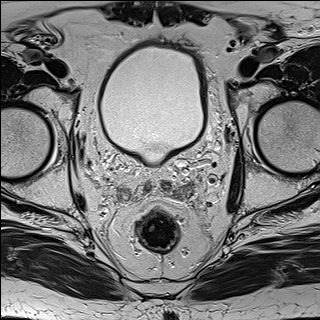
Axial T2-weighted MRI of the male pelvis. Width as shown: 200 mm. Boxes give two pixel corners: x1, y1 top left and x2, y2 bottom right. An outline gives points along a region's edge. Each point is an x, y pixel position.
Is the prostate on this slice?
No. The slice is superior to the prostate base.